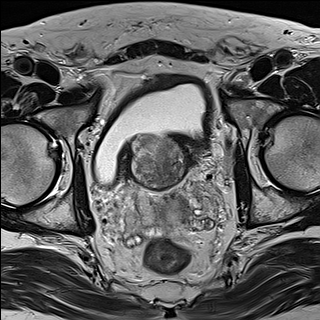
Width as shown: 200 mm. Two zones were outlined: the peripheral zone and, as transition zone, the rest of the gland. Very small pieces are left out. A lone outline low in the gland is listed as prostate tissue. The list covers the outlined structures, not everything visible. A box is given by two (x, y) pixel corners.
Prostate MRI, axial T2-weighted image. The transition zone (TZ) is at box (131, 135)-(184, 188).